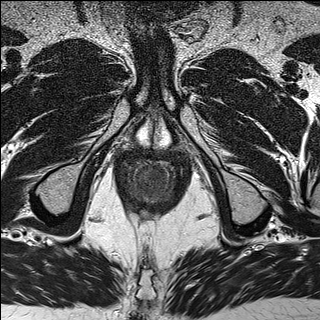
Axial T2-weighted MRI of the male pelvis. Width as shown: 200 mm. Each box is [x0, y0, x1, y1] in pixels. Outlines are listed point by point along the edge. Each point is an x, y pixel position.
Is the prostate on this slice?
No. The slice lies below the apex of the gland.